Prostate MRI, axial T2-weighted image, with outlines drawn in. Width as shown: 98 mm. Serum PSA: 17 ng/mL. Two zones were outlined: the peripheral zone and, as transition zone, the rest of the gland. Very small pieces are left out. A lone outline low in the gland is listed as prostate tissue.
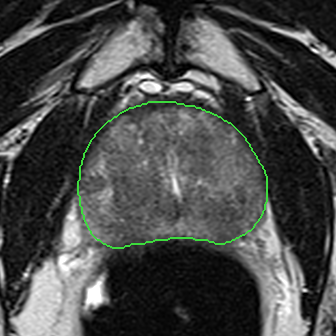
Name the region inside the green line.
Prostate tissue.